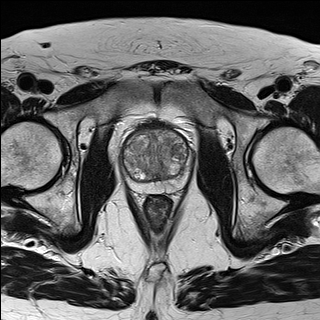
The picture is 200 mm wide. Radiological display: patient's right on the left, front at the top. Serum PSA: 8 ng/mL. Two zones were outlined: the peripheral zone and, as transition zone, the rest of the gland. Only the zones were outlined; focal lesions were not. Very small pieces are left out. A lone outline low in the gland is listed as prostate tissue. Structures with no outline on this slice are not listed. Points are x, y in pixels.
{"study": "Prostate MRI, axial T2-weighted image", "peripheral zone (PZ)": "(164, 186)", "transition zone": "(152, 153)", "transition zone share": "about 75% of the gland's area", "peripheral zone signal": "hyperintense to the transition zone"}